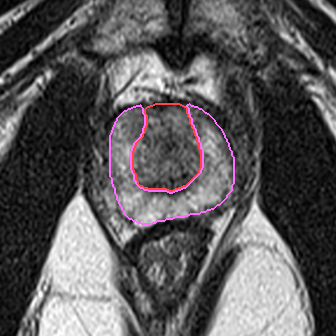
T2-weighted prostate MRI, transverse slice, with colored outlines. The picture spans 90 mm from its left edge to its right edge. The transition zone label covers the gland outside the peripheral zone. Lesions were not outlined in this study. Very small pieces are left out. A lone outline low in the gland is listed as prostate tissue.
Outlined in magenta: the peripheral zone. Outlined in red: the transition zone (TZ).
On this slice the prostate is 34 mm wide and 33 mm front to back. The transition zone makes up about 40% of the gland's cross-section. The peripheral zone has higher T2 signal than the transition zone.